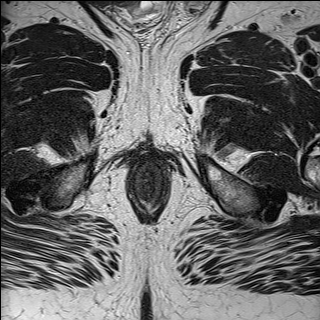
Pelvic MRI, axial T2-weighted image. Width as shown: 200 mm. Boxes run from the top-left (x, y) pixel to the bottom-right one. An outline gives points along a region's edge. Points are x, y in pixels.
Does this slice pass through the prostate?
This slice does not pass through the prostate. The slice lies below the apex of the gland.